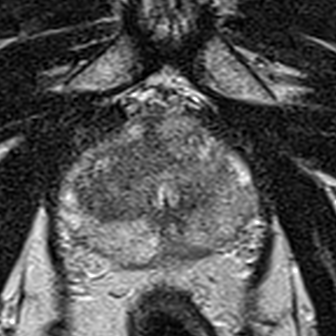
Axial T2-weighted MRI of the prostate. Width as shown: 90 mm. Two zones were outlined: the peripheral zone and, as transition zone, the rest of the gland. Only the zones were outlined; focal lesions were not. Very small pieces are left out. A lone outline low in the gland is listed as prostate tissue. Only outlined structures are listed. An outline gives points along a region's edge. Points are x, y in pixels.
- Position of the peripheral zone: outline 238,156 256,182 251,216 230,237 190,258 116,265 88,249 69,224 65,186 73,172 79,199 94,216 108,223 135,223 212,200 230,184.
- The transition zone (TZ) is at outline 158,120 194,122 240,154 231,186 152,222 100,222 78,200 75,173 109,141.
- On this slice the prostate is 51 mm wide and 39 mm front to back.